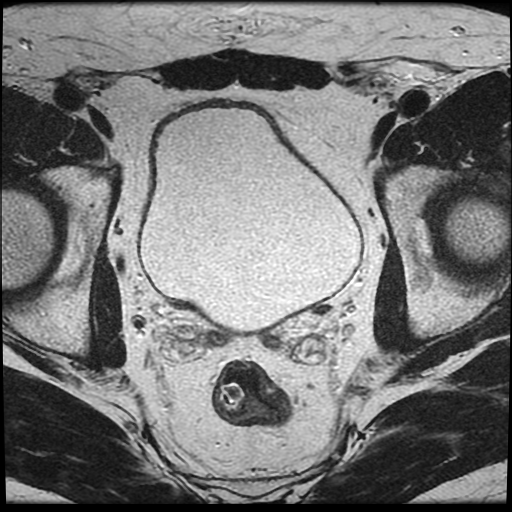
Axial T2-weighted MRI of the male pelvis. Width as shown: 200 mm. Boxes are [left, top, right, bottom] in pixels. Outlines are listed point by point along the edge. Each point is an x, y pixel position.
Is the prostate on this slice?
No. The slice is superior to the prostate base.